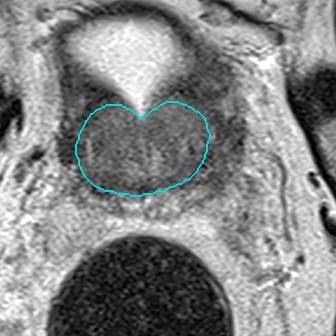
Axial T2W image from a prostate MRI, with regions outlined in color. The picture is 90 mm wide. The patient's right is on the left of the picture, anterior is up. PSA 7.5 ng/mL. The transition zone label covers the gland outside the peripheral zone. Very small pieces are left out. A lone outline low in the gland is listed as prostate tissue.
- The cyan line outlines the transition zone (TZ).
Level: base.